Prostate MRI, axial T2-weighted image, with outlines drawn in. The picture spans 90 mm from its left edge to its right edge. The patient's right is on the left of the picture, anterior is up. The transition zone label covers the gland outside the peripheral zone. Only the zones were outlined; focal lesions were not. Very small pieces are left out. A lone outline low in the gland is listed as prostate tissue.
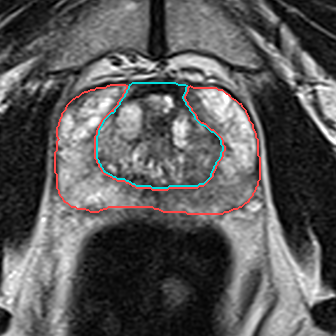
Outlines: The red line outlines the peripheral zone (PZ). Cyan: the transition zone.
This slice is at the mid-gland. The peripheral zone has higher T2 signal than the transition zone.